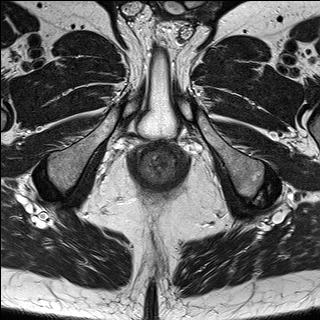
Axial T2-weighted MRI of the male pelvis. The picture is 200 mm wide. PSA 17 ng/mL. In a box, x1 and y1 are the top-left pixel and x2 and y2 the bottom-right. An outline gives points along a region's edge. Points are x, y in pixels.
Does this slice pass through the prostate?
No. The slice is inferior to the prostate apex.